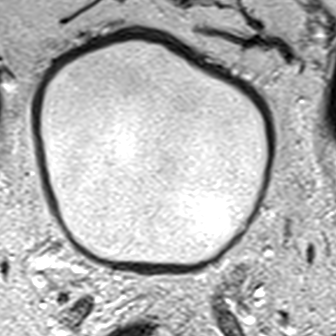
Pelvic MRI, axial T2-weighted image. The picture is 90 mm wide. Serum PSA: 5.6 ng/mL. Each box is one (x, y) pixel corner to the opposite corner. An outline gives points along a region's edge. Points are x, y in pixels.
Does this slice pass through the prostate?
No. The slice is superior to the prostate base.